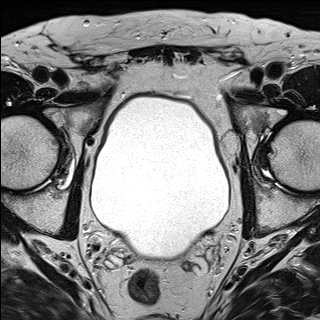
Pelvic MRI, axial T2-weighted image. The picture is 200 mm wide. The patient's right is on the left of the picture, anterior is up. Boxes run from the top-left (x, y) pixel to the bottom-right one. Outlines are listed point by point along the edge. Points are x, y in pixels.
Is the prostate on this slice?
No. The slice is superior to the prostate base.